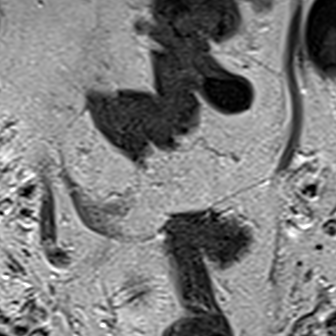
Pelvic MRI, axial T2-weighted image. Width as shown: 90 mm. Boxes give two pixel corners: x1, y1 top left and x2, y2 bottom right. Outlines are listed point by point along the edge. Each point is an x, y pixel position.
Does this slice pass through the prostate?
The prostate is not on this slice. The slice is superior to the prostate base.